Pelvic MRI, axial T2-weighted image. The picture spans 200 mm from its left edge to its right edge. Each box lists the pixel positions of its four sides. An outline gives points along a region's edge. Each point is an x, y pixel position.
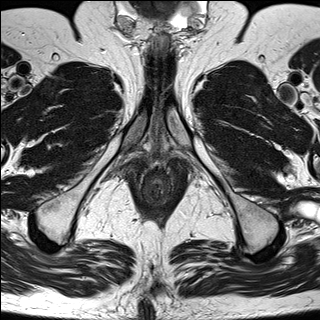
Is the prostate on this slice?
This slice does not pass through the prostate. The slice is inferior to the prostate apex.